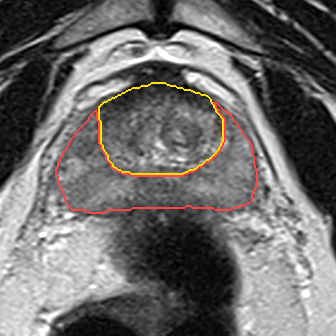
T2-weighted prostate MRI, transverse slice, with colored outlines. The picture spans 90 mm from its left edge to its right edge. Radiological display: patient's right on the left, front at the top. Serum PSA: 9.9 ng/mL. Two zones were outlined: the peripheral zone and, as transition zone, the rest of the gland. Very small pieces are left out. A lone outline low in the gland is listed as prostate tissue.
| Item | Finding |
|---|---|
| Red | peripheral zone (PZ) |
| Yellow | transition zone (TZ) |
This slice is at the mid-gland. About 45% of the gland's area here is transition zone.